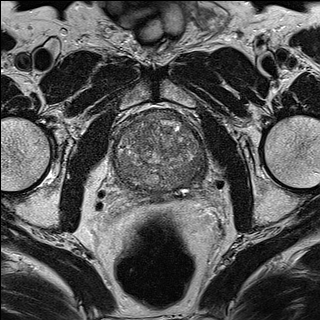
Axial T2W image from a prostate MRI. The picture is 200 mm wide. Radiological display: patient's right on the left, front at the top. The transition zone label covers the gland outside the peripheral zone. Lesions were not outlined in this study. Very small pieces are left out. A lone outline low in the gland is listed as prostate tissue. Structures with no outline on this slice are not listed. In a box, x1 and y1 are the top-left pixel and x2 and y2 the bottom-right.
Position of the transition zone: box x1=113 y1=117 x2=202 y2=197.